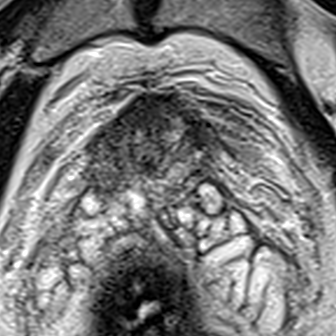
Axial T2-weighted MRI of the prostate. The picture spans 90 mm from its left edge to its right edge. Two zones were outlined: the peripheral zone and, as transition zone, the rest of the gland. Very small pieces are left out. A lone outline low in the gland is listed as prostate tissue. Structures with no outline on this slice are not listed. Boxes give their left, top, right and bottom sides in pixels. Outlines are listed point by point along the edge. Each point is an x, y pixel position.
This slice is at the base. Position of the peripheral zone (PZ): outline (101, 144) (113, 166) (136, 183) (114, 187) (98, 176) (95, 155). Position of the transition zone (TZ): box left=106, top=116, right=204, bottom=184. On this slice the prostate is 29 mm wide and 19 mm front to back. About 90% of the gland's area here is transition zone.